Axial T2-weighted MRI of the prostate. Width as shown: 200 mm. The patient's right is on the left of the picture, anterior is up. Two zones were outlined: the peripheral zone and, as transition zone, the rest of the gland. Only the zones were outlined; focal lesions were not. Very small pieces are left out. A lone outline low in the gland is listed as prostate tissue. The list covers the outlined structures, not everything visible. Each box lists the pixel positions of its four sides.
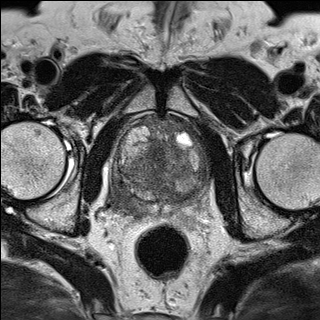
{"transition zone": "box left=116, top=116, right=207, bottom=204"}